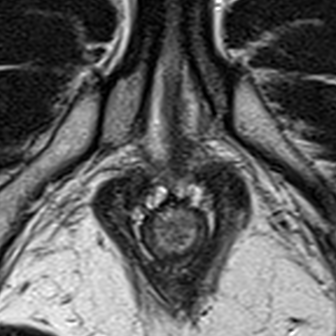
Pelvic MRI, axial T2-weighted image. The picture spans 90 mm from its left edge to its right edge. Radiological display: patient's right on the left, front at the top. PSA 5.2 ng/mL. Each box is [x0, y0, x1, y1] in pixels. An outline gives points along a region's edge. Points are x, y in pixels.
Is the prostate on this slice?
This slice does not pass through the prostate. The slice is inferior to the prostate apex.